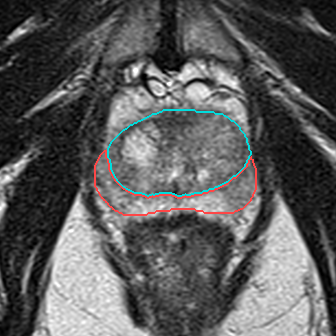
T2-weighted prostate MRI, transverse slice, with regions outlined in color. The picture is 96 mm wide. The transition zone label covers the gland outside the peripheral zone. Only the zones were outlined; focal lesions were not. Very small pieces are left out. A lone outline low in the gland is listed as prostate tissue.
- Red: the peripheral zone (PZ).
- The cyan line outlines the transition zone.
This slice is at the apex. The gland measures 46 mm transverse by 31 mm anteroposterior on this slice. About 70% of the gland's area here is transition zone.